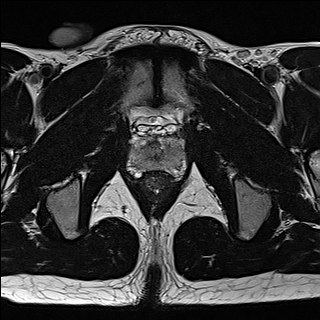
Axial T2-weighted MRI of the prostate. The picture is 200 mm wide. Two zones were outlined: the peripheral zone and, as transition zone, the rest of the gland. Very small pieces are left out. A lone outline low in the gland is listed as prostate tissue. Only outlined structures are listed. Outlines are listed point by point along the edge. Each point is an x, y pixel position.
Level: apex. Peripheral zone: outline 161,138 169,139 182,148 184,155 181,163 172,169 150,169 143,171 135,168 130,157 134,145 148,139 144,149 146,156 150,160 157,162 164,157 166,152. The transition zone (TZ) is at outline 153,137 161,138 166,150 164,158 158,162 149,160 144,151 148,139. The transition zone makes up about 30% of the gland's cross-section.